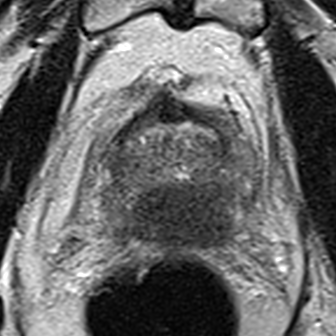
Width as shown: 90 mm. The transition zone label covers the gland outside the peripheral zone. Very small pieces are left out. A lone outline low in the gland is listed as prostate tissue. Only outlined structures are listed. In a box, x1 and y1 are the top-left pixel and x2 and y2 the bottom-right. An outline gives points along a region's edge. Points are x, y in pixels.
T2-weighted prostate MRI, transverse slice. Position of the peripheral zone: outline 132,92 160,96 122,133 110,170 127,199 152,216 192,216 217,202 234,179 224,131 234,118 252,130 262,165 262,201 235,244 210,256 178,256 119,241 96,225 89,211 89,151. The transition zone (TZ) is at box x1=110 y1=92 x2=234 y2=218. About 50% of the gland's area here is transition zone.